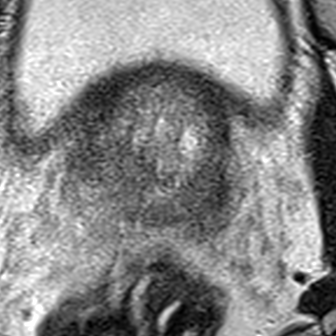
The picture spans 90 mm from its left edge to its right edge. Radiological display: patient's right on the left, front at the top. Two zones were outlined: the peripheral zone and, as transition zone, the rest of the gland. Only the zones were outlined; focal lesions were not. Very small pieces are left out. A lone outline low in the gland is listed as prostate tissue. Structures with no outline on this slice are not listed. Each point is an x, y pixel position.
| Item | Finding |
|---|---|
| Study | T2-weighted prostate MRI, transverse slice |
| Level | base |
| Transition zone | (152, 161) |